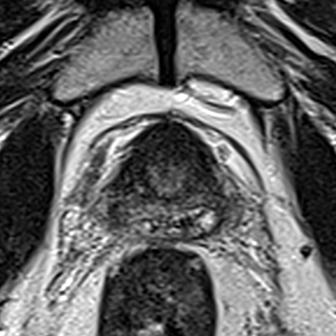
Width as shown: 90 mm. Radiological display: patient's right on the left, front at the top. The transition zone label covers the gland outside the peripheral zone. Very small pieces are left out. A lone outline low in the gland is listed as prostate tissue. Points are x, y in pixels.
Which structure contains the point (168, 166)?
The transition zone.
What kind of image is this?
Axial T2W image from a prostate MRI.
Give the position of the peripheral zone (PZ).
(158, 220).
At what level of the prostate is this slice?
Base.